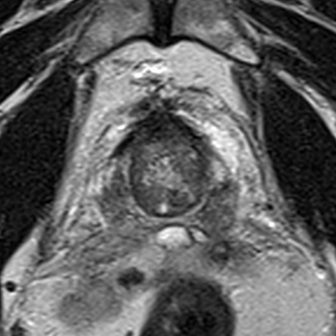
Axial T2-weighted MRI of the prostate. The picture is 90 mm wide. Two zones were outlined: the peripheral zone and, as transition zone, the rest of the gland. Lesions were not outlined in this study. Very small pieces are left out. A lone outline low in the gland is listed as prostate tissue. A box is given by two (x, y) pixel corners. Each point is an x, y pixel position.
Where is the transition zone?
Box (127, 124)-(211, 215).
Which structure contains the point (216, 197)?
The peripheral zone.
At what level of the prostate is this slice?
Mid-gland.